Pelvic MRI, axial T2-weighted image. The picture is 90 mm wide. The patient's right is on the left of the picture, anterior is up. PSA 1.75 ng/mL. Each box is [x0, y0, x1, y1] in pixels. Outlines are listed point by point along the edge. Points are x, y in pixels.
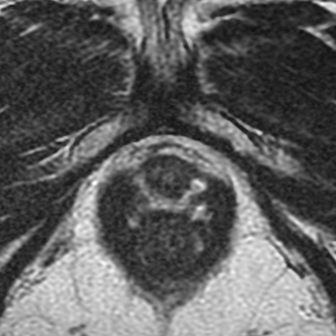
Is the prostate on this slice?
No. The slice is inferior to the prostate apex.